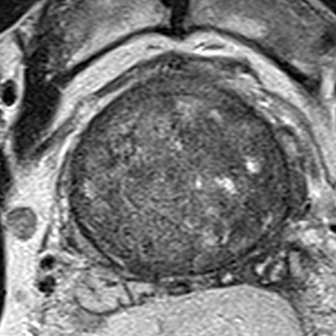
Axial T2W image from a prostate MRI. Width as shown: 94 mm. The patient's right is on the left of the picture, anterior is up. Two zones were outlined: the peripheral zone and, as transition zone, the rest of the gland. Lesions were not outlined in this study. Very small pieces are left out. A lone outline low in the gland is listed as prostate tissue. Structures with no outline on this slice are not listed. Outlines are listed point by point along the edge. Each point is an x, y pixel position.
Transition zone: outline (156, 81) (202, 81) (237, 97) (286, 156) (289, 199) (280, 223) (254, 249) (209, 271) (130, 269) (87, 237) (74, 211) (85, 134) (106, 108).